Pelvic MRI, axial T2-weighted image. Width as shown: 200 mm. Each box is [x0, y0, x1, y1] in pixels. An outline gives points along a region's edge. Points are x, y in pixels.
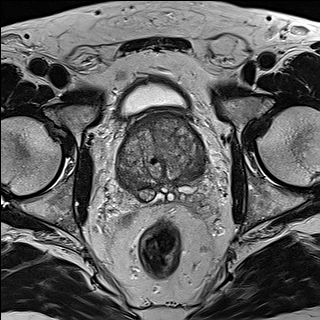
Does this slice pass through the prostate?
Yes.
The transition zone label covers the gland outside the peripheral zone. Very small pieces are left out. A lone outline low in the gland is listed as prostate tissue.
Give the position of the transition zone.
Box [117, 113, 205, 190].